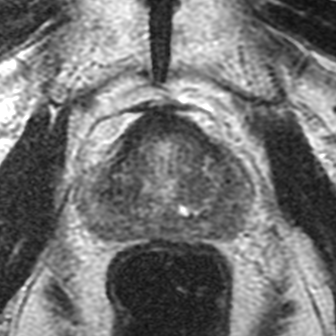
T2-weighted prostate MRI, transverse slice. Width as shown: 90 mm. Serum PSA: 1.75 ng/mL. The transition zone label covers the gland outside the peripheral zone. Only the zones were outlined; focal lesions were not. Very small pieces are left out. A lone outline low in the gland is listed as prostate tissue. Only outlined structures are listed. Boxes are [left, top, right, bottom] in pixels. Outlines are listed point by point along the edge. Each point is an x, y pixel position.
- This slice is at the mid-gland.
- Position of the peripheral zone: outline 114,150 108,188 113,201 122,210 133,215 205,215 224,200 238,170 246,190 243,223 226,237 192,232 162,232 133,240 97,237 82,220 84,187 92,172.
- Position of the transition zone (TZ): box [108, 113, 237, 216].
- The gland measures 44 mm transverse by 34 mm anteroposterior on this slice.
- The transition zone makes up about 65% of the gland's cross-section.